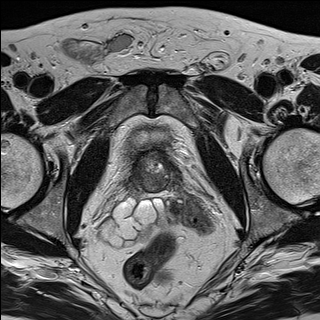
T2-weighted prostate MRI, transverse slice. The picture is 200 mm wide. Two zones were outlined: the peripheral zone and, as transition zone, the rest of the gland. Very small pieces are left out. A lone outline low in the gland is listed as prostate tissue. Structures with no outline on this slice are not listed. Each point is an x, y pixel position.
{"level": "base", "transition zone": "(153, 170)"}